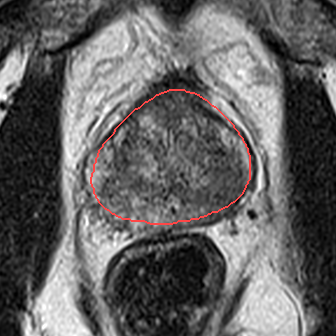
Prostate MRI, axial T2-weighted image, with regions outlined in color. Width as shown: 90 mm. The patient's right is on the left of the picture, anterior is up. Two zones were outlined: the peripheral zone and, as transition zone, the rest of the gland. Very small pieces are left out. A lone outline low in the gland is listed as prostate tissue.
{"red": "transition zone (TZ)"}